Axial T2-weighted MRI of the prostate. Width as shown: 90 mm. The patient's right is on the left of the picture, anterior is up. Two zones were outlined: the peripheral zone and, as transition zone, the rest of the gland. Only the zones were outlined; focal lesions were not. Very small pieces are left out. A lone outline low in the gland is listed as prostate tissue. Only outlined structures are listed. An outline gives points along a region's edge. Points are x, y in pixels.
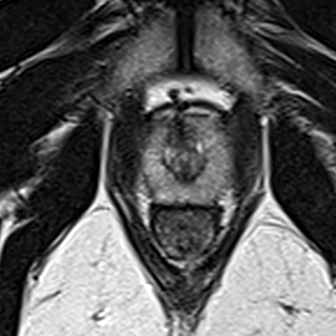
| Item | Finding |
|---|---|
| Level | apex |
| Peripheral zone (PZ) | outline (214, 124) (233, 143) (235, 165) (228, 184) (219, 193) (207, 198) (180, 198) (152, 187) (142, 169) (142, 145) (145, 138) (155, 131) (161, 162) (178, 179) (188, 184) (197, 184) (212, 164) (214, 151) (207, 138) (207, 128) |
| Transition zone (TZ) | outline (167, 121) (207, 122) (214, 156) (202, 182) (187, 184) (161, 163) (154, 129) |
| Peripheral zone signal | hyperintense to the transition zone |